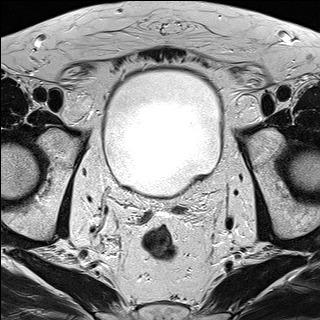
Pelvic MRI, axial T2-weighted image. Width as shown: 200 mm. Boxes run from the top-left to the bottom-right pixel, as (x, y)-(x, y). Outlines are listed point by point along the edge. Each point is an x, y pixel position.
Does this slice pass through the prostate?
No. The slice is superior to the prostate base.